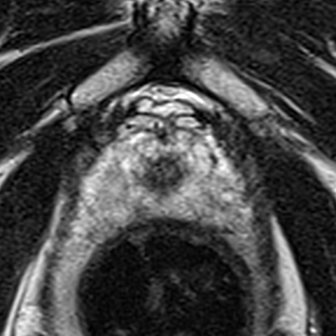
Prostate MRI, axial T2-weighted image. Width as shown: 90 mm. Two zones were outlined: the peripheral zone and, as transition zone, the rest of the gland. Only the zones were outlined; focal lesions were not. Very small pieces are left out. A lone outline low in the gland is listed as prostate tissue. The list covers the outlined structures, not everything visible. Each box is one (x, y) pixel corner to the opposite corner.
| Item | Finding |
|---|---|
| Peripheral zone (PZ) | box (79, 127) to (238, 229) |
| Transition zone | box (135, 152) to (191, 194) |
| Gland size | 43 x 28 mm (transverse x anteroposterior) |
| Transition zone share | about 15% of the gland's area |
| Peripheral zone signal | hyperintense to the transition zone |